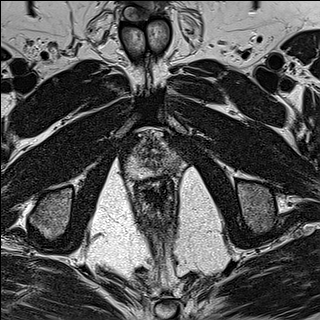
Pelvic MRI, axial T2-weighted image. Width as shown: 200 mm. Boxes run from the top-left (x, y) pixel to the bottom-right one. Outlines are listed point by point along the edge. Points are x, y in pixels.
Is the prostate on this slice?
Yes.
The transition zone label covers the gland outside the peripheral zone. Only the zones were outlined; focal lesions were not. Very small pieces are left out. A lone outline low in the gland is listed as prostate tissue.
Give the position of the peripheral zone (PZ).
Outline 160,140 168,143 178,155 179,159 178,170 175,173 162,176 142,179 130,178 127,173 127,162 132,153 137,155 148,167 152,169 156,169 162,163 164,155 160,145.
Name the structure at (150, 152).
The transition zone (TZ).
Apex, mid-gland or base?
Apex.